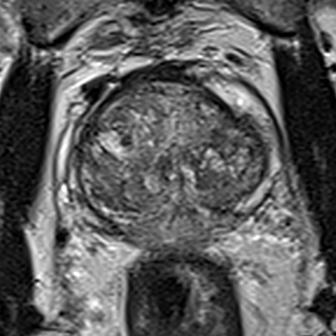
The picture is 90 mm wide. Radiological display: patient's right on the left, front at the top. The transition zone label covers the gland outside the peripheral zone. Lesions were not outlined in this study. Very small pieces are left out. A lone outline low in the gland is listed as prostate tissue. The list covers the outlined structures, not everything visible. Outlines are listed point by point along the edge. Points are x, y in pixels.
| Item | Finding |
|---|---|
| Study | T2-weighted prostate MRI, transverse slice |
| Level | mid-gland |
| Peripheral zone | outline 76,161 76,176 91,206 113,223 127,228 194,228 209,223 245,196 263,164 263,172 256,191 238,209 238,216 205,244 199,247 154,249 101,235 82,221 74,202 |
| Transition zone (TZ) | outline 157,79 203,86 263,150 247,198 195,230 111,225 75,179 75,152 94,112 120,89 |
| Transition zone share | about 85% of the gland's area |